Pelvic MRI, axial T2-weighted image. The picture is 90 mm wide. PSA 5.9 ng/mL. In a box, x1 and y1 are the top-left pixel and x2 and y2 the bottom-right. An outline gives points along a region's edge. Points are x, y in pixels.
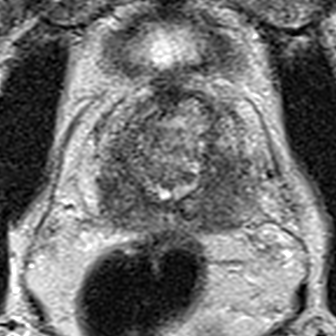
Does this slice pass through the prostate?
Yes.
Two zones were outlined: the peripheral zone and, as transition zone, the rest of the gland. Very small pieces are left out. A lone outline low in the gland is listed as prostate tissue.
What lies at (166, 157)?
The transition zone (TZ).
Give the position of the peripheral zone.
Outline 151,90 165,90 166,99 122,146 122,167 132,185 169,207 183,207 204,191 213,131 210,103 246,131 260,161 260,206 243,225 213,232 148,230 105,221 87,208 80,187 83,137 108,107.